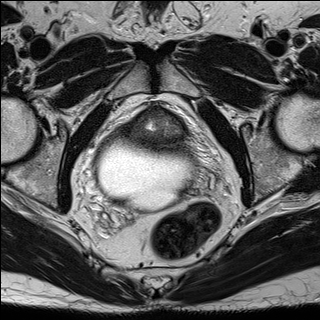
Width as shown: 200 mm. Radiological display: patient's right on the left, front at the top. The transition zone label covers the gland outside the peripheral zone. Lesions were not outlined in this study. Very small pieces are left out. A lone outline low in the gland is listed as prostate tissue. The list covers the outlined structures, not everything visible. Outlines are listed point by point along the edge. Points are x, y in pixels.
Findings: T2-weighted prostate MRI, transverse slice. Level: base. The transition zone (TZ) is at outline 155,107 180,119 186,129 184,140 163,146 137,135 134,123.